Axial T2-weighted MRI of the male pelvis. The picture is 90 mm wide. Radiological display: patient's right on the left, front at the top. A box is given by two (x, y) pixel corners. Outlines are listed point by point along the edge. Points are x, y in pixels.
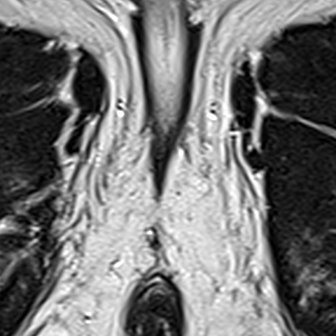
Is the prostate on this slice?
The prostate is not on this slice. The slice is inferior to the prostate apex.